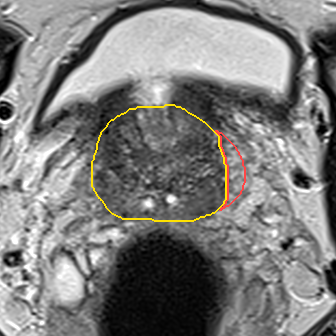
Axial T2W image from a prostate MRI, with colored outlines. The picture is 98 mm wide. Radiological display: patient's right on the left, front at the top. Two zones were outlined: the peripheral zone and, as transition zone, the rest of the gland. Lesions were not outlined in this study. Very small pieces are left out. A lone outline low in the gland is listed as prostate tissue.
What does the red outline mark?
The peripheral zone.
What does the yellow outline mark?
The transition zone (TZ).
The slice passes through the prostate at the base.